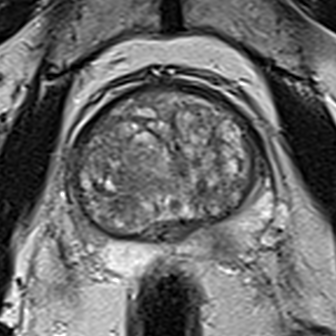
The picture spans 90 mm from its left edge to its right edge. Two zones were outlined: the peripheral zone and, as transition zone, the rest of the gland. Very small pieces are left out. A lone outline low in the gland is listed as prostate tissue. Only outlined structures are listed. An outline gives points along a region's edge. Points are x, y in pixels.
- T2-weighted prostate MRI, transverse slice.
- Level: mid-gland.
- Peripheral zone: outline 262,168 273,191 273,211 247,249 228,256 172,256 130,276 113,272 87,248 70,202 71,196 102,232 154,242 180,242 239,209 254,191.
- Transition zone (TZ): outline 154,81 234,110 264,162 241,210 181,244 100,233 64,178 88,122 128,89.
- The peripheral zone has higher T2 signal than the transition zone.